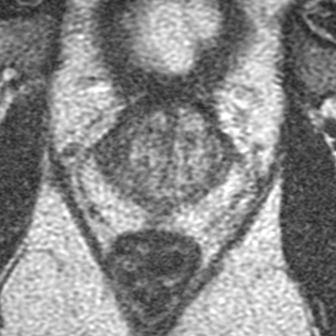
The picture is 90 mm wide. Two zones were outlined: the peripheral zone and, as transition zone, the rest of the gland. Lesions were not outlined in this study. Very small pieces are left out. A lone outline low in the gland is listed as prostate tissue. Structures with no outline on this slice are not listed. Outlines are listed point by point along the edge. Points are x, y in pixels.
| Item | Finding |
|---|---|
| Study | T2-weighted prostate MRI, transverse slice |
| Peripheral zone (PZ) | outline 235,149 245,162 239,202 229,215 203,230 124,230 103,218 84,193 83,164 89,150 102,175 123,199 148,208 182,208 205,195 230,169 |
| Transition zone (TZ) | outline 151,101 197,105 237,146 232,171 183,210 121,201 86,148 |
| Transition zone share | about 70% of the gland's area |
| Peripheral zone signal | hyperintense to the transition zone |